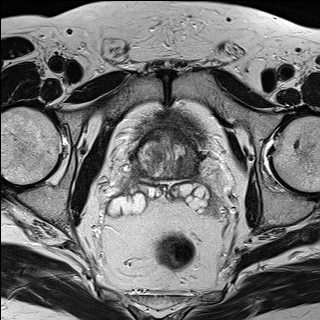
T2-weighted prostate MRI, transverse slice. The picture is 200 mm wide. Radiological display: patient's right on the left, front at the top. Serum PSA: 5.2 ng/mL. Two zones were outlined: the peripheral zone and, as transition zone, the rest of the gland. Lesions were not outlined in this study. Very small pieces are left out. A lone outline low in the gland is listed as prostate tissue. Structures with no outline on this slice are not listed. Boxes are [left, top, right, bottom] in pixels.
The slice passes through the prostate at the base. Transition zone (TZ): box [136, 129, 199, 181].